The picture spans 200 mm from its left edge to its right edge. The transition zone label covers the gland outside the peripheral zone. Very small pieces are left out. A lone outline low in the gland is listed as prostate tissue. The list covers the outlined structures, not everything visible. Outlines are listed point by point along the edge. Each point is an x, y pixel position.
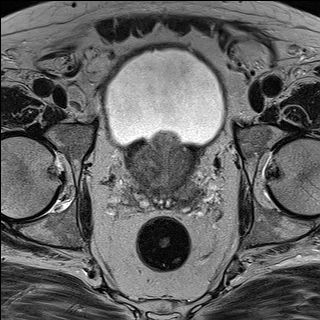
Findings: Axial T2-weighted MRI of the prostate. The transition zone (TZ) is at outline (164, 132) (173, 135) (191, 153) (194, 163) (183, 182) (174, 188) (157, 191) (138, 178) (133, 158) (141, 146) (151, 145).